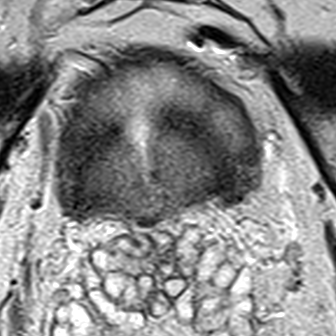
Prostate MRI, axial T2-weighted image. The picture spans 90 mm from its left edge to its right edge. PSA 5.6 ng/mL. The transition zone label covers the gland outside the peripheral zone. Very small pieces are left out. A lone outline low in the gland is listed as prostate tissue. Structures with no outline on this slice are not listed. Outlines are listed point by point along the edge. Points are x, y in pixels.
Level: base. Position of the transition zone: outline 164,136 191,141 209,163 192,201 135,216 99,191 93,173 106,151.